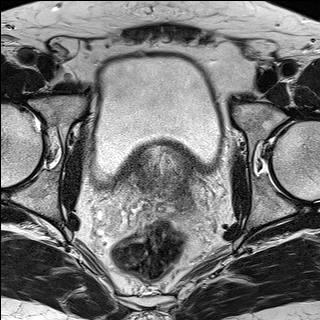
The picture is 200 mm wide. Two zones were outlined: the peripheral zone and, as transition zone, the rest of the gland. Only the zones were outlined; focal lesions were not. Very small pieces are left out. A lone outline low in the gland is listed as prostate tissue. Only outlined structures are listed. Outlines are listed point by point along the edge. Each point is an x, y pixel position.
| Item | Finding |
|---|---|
| Study | T2-weighted prostate MRI, transverse slice |
| Level | base |
| Transition zone | outline 152,145 167,145 179,153 183,171 175,182 155,183 141,170 140,155 |